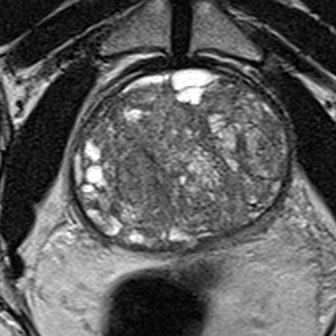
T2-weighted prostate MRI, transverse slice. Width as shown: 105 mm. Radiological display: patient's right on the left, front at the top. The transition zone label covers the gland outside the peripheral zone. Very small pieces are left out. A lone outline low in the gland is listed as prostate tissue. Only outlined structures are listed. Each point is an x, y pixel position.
Position of the peripheral zone (PZ): (245, 233). The transition zone (TZ) is at (183, 154). On this slice the prostate is 69 mm wide and 58 mm front to back. The transition zone makes up about 95% of the gland's cross-section.